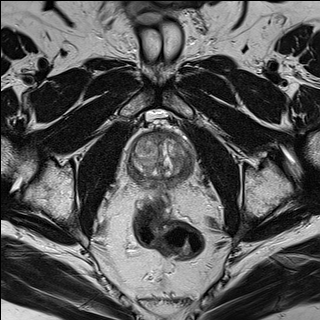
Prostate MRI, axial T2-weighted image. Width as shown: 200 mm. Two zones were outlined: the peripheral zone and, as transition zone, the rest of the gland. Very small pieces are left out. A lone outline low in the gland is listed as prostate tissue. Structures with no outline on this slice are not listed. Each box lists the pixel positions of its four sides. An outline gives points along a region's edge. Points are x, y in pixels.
- Peripheral zone (PZ): outline (176, 134) (188, 144) (192, 153) (191, 169) (183, 178) (167, 184) (148, 184) (139, 180) (133, 175) (129, 168) (128, 162) (130, 146) (134, 142) (134, 148) (132, 152) (133, 165) (142, 176) (148, 179) (172, 179) (176, 177) (183, 169) (185, 161) (184, 148).
- The transition zone is at box left=132, top=129, right=185, bottom=179.
- The gland measures 40 mm transverse by 34 mm anteroposterior on this slice.
- About 80% of the gland's area here is transition zone.